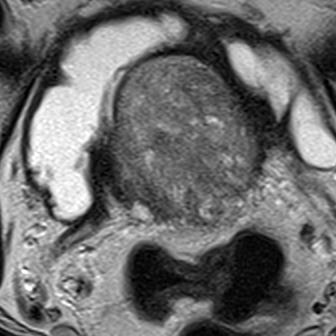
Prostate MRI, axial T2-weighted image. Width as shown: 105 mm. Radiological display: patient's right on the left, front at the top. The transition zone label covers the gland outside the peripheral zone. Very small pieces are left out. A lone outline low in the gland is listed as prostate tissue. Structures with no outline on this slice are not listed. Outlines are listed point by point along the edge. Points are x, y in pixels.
Findings: Position of the transition zone (TZ): outline 155,52 207,58 253,117 263,145 259,171 229,211 202,220 158,214 117,174 113,90 130,65.